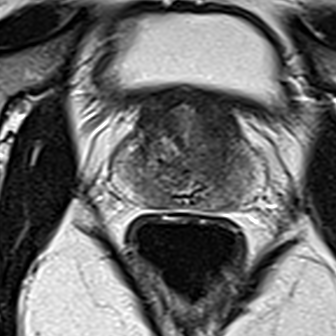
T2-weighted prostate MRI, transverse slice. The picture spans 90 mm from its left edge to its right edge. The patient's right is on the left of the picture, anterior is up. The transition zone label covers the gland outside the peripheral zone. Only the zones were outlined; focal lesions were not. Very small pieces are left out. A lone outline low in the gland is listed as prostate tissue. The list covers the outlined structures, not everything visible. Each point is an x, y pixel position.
Findings: Peripheral zone (PZ): right part (123, 163); left part (250, 180). Transition zone (TZ): (188, 152). The gland measures 40 mm transverse by 28 mm anteroposterior on this slice. The peripheral zone has higher T2 signal than the transition zone.